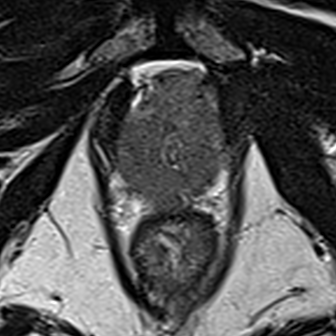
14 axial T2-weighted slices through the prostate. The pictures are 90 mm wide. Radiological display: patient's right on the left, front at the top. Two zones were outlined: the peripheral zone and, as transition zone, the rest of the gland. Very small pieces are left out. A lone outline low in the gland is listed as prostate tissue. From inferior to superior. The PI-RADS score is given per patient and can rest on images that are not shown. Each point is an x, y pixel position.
Picture 1, apex. The outlined prostate tissue is at (169, 143).
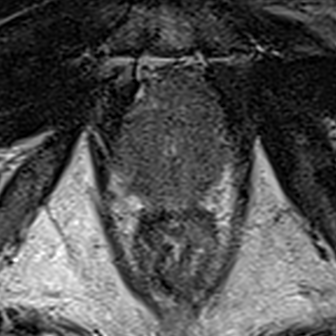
Picture 2, apex. The outlined prostate tissue is at (173, 139).
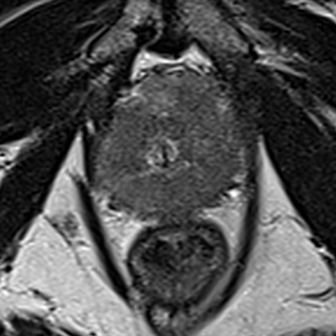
Picture 3, apex. Position of the outlined prostate tissue: (176, 138).
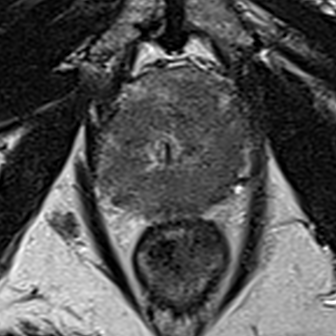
Picture 4, apex. Outlined prostate tissue: (176, 138).
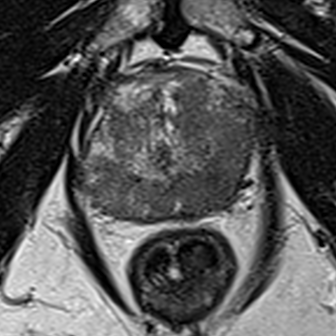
Picture 5, mid-gland. Position of the peripheral zone: (133, 194).
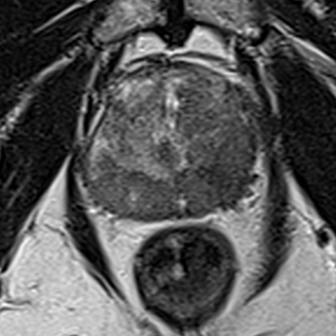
Picture 6, mid-gland. Peripheral zone: (188, 191).
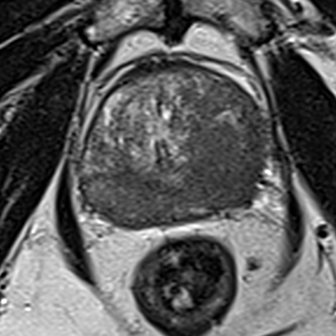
Picture 7, mid-gland. Peripheral zone: (230, 161).
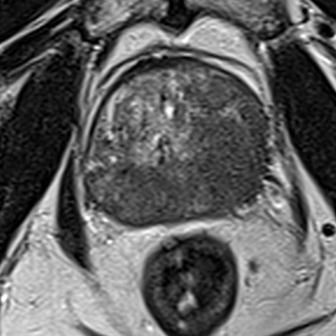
Picture 8, mid-gland. Position of the peripheral zone: (226, 172).
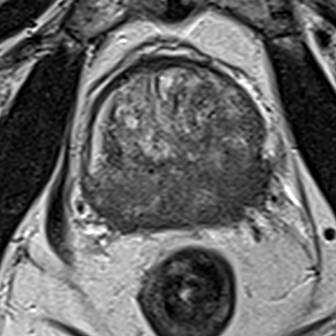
Picture 9, mid-gland. The peripheral zone is at (132, 195).
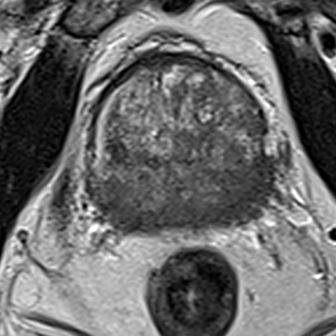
Picture 10, mid-gland. The peripheral zone is at (139, 196).
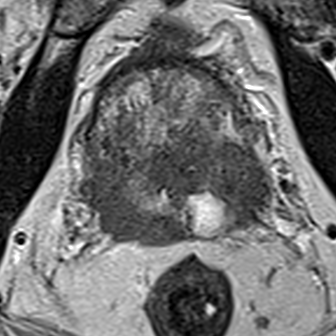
Picture 11, base. Position of the peripheral zone: (154, 205).
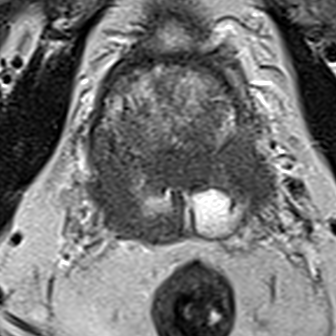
Picture 12, base. Peripheral zone: (159, 203).
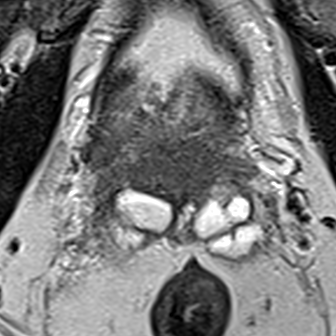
Picture 13, base. Position of the transition zone (TZ): (172, 136).
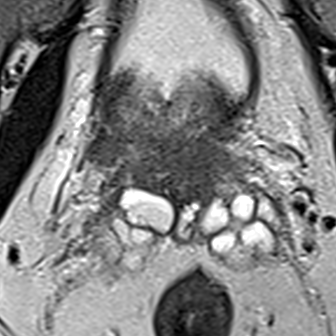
Picture 14, base. The transition zone (TZ) is at (180, 122).
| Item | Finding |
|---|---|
| Gland | 45 x 50 mm (transverse x anteroposterior) at its widest |
| PI-RADS | 5 (clinically significant cancer highly likely) |